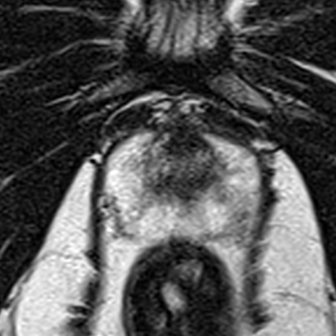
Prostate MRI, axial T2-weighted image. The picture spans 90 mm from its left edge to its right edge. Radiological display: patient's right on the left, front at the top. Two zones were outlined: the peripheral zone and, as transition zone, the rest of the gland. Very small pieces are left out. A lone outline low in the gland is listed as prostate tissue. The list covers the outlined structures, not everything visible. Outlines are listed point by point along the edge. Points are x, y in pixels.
Peripheral zone: outline 146,130 171,138 156,149 153,166 175,186 195,186 210,171 210,152 195,136 215,132 246,148 261,172 248,219 184,244 156,242 123,222 105,201 102,176 118,147. Transition zone: outline 172,137 196,137 212,151 212,172 200,186 174,188 152,171 154,148. On this slice the prostate is 42 mm wide and 30 mm front to back. The peripheral zone has higher T2 signal than the transition zone.